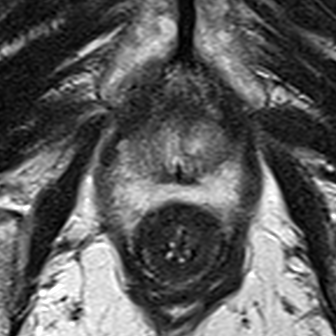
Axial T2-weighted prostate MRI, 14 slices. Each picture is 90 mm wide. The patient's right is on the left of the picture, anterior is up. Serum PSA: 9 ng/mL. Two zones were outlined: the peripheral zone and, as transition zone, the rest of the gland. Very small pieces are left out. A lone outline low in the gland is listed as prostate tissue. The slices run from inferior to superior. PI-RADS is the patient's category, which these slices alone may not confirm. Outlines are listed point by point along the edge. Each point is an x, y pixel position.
Picture 1, apex. Peripheral zone (PZ): outline 146,126 151,127 142,146 145,157 156,168 177,175 208,168 219,157 225,136 243,168 233,198 213,208 176,201 151,210 138,210 119,200 110,182 112,160 124,141.
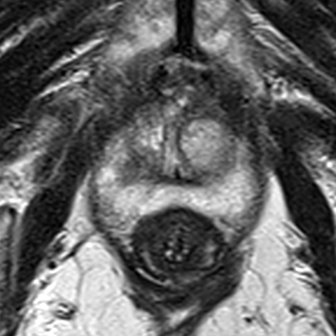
Picture 2, apex. The peripheral zone (PZ) is at outline 132,120 129,137 138,160 148,170 176,180 202,177 221,165 229,146 230,124 247,138 259,162 254,198 228,217 200,215 183,208 167,208 151,217 124,217 112,212 98,198 93,168 105,143.
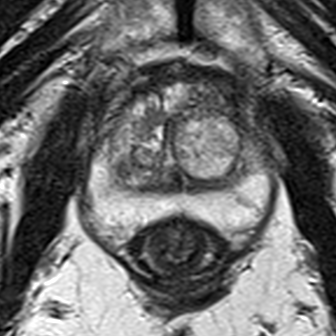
Picture 3, apex. The peripheral zone (PZ) is at outline 109,127 107,148 115,167 130,182 160,191 199,191 229,182 254,162 260,143 273,164 273,193 261,224 249,233 220,233 174,215 135,231 115,233 98,226 89,212 86,182 96,143.
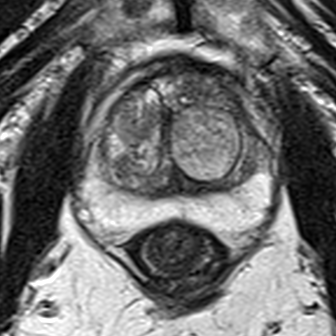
Picture 4, mid-gland. Peripheral zone (PZ): outline 100,129 98,150 103,167 123,184 152,194 180,196 225,189 245,180 264,161 268,151 275,200 266,221 242,238 225,238 174,219 129,236 101,231 91,223 79,198 84,162.
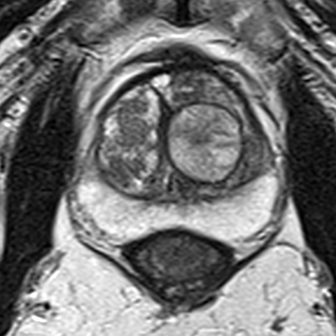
Picture 5, mid-gland. Peripheral zone (PZ): outline 95,146 103,174 142,196 169,201 218,196 265,172 275,153 282,193 263,229 236,243 183,229 119,243 91,226 79,201 82,168.
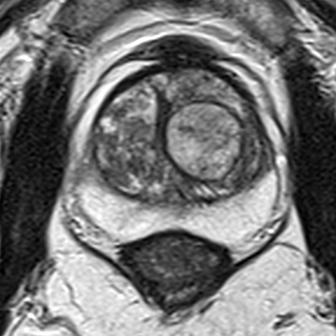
Picture 6, mid-gland. Peripheral zone (PZ): outline 93,143 101,174 118,189 150,201 204,203 229,196 261,171 267,151 278,170 278,192 256,236 242,245 229,247 192,229 169,229 126,243 91,221 82,205 79,177.
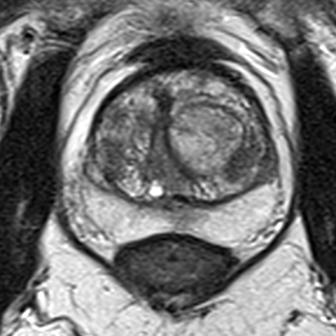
Picture 7, mid-gland. The peripheral zone (PZ) is at outline 93,150 96,164 113,184 148,201 215,203 230,198 263,174 269,154 280,166 282,191 259,233 237,245 218,245 193,233 155,233 142,240 124,240 100,228 89,212 82,166.
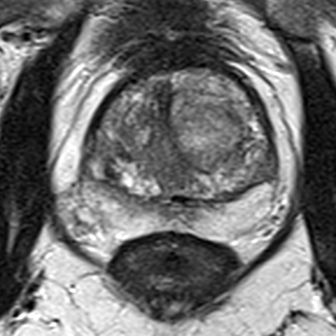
Picture 8, mid-gland. Peripheral zone (PZ): outline 93,146 98,164 118,184 157,201 213,203 230,198 251,186 266,171 269,161 278,175 275,196 263,222 237,238 206,238 183,229 158,229 142,238 124,238 105,228 91,209 84,164.
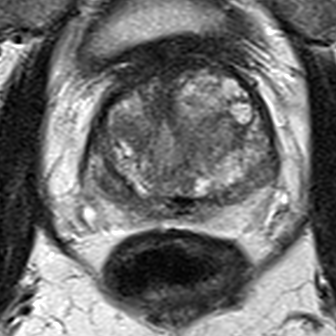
Picture 9, mid-gland. Position of the peripheral zone (PZ): outline 100,134 105,164 127,186 143,194 176,201 212,201 227,196 254,176 267,152 273,159 273,188 257,218 226,238 218,240 188,229 122,231 101,215 86,187 89,152.
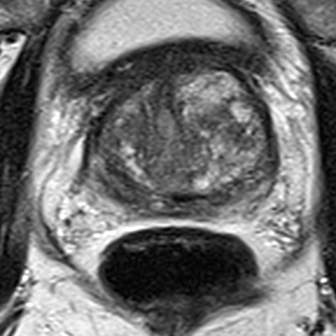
Picture 10, mid-gland. Peripheral zone (PZ): outline 104,125 103,150 112,169 129,186 162,198 207,201 236,189 261,164 269,127 278,142 278,159 268,182 250,200 215,215 168,215 120,203 103,191 89,165 91,141.
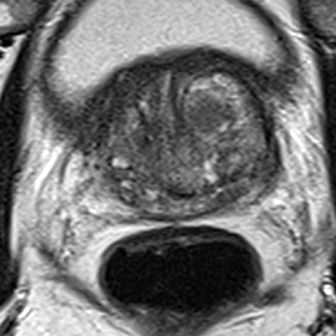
Picture 11, base. The transition zone is at outline 187,71 222,71 247,85 265,116 265,143 253,175 226,197 157,205 123,185 110,125 142,83.
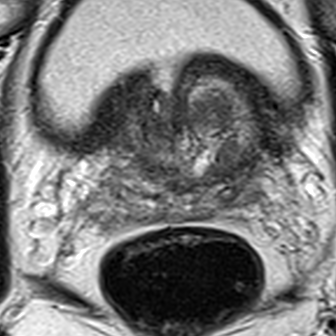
Picture 12, base. The transition zone is at outline 202,76 223,76 243,90 256,140 236,171 180,186 139,164 124,115 139,93.
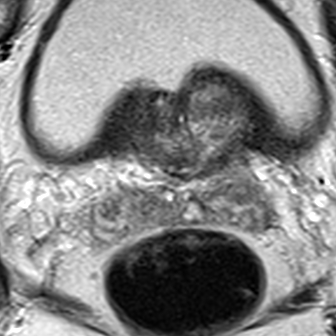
Picture 13, base. The transition zone is at outline 210,77 227,81 245,107 234,148 191,172 149,162 133,131 139,107.
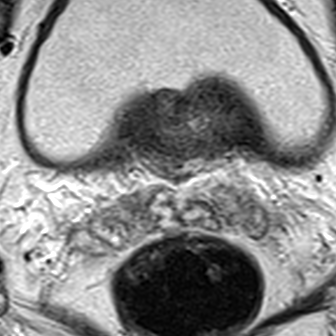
Picture 14, base. Transition zone: outline 196,96 212,98 221,105 224,113 221,126 210,137 198,142 182,145 169,140 161,132 161,115 168,108.
- Largest cross-section: about 54 x 49 mm (transverse x anteroposterior).
- The transition zone accounts for about 70% of the outlined gland volume.
- PI-RADS category: 2, clinically significant cancer unlikely.